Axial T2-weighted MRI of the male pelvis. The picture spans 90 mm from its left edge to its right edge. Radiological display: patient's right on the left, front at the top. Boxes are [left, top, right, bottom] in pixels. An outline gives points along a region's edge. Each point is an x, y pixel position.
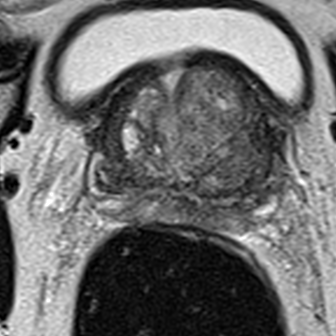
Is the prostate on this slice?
Yes.
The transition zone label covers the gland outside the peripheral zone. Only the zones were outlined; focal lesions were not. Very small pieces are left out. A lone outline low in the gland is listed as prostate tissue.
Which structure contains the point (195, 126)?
The transition zone.